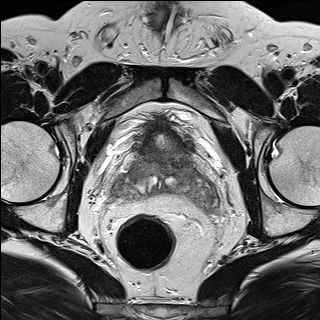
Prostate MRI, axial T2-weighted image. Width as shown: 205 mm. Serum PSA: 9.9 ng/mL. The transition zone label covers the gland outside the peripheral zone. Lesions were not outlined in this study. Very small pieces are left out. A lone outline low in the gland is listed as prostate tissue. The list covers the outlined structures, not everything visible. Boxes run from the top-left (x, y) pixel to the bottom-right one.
- This slice is at the base.
- Peripheral zone: box (132, 154) to (190, 178).
- Transition zone: box (137, 125) to (190, 163).